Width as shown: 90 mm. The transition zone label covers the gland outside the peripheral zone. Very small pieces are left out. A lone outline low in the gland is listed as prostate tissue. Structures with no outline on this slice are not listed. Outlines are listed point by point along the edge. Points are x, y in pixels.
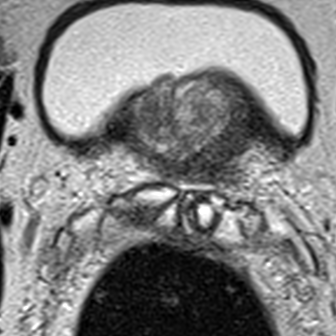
T2-weighted prostate MRI, transverse slice. The transition zone (TZ) is at outline (185, 77) (231, 84) (250, 116) (241, 150) (199, 177) (160, 167) (129, 133) (129, 107) (148, 85).